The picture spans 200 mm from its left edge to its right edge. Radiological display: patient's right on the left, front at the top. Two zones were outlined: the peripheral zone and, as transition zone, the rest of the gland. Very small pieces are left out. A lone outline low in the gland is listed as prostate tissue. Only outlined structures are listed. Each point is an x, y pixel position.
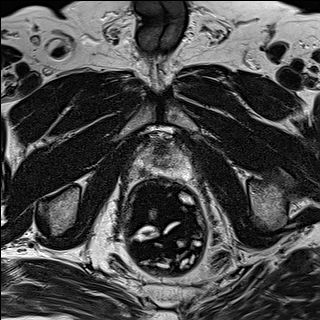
T2-weighted prostate MRI, transverse slice. Level: apex. The peripheral zone is at (184, 172). Transition zone (TZ): (161, 156). On this slice the prostate is 35 mm wide and 23 mm front to back. The peripheral zone is hyperintense to the transition zone.